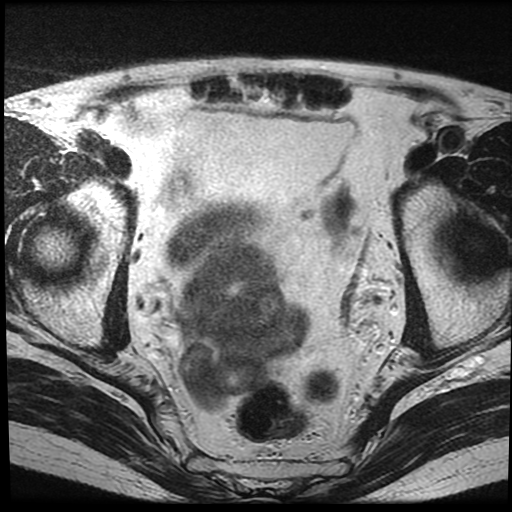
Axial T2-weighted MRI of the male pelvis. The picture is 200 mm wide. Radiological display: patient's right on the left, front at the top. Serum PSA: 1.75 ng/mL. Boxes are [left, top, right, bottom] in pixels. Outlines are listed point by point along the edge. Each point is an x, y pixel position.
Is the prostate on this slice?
The prostate is not on this slice. The slice is superior to the prostate base.